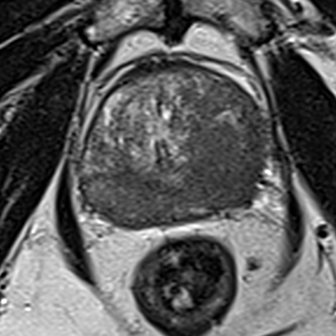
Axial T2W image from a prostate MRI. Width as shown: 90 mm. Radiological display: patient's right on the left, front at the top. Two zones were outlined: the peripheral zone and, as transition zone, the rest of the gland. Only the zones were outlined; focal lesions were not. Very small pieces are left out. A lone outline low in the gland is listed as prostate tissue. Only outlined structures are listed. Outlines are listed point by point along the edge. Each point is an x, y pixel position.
The slice passes through the prostate at the mid-gland. Position of the peripheral zone: outline 248,105 263,125 263,160 254,186 234,203 175,222 134,222 110,215 90,193 86,180 98,175 181,180 214,126. The transition zone is at outline 163,62 213,69 254,104 214,127 182,181 85,180 87,138 111,87. On this slice the prostate is 49 mm wide and 43 mm front to back.